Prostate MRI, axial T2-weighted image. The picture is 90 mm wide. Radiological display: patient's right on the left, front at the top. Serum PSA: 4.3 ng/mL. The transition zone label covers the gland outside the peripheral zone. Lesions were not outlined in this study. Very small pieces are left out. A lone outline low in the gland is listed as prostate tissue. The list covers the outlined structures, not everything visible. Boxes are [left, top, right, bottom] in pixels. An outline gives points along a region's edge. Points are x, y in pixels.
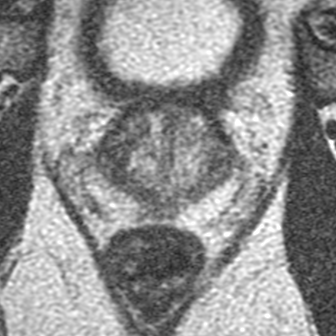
This slice is at the base. Peripheral zone (PZ): outline 91,152 124,192 151,208 163,211 189,208 209,196 237,172 236,191 228,207 208,221 125,220 110,217 92,208 84,191 83,166. Transition zone (TZ): box [92, 98, 237, 211]. The gland measures 41 mm transverse by 33 mm anteroposterior on this slice. The peripheral zone is hyperintense to the transition zone.